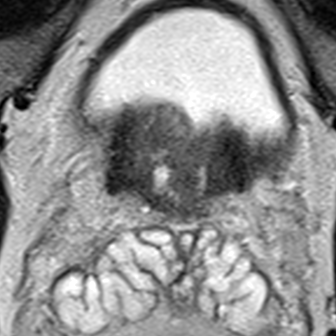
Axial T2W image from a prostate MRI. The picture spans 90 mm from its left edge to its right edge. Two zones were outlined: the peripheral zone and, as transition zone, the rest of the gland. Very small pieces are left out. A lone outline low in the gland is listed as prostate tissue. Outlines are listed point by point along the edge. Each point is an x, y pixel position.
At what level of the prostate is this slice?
Base.
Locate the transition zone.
Outline 157,105 218,139 225,159 220,185 179,213 158,210 128,167 135,120.